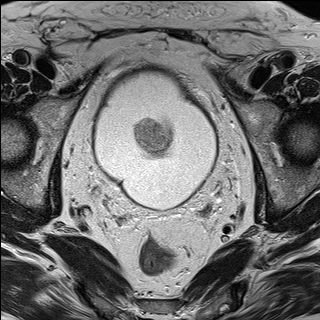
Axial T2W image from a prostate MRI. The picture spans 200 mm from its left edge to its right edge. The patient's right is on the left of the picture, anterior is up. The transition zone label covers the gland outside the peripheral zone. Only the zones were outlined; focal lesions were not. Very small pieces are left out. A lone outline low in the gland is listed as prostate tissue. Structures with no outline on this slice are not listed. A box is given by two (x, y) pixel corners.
- This slice is at the base.
- Position of the transition zone: box (136, 120)-(167, 152).